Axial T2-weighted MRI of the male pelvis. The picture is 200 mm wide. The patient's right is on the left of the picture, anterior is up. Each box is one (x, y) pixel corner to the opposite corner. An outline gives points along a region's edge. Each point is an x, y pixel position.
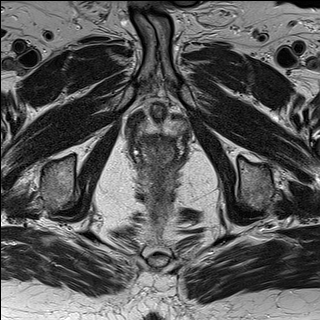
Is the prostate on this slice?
The prostate is not on this slice. The slice is inferior to the prostate apex.